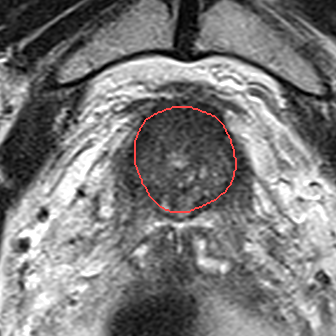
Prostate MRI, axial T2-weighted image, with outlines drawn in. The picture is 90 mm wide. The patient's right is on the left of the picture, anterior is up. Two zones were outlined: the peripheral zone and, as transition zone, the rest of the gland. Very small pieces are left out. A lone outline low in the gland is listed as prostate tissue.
Outlined in red: the transition zone (TZ).
This slice is at the base.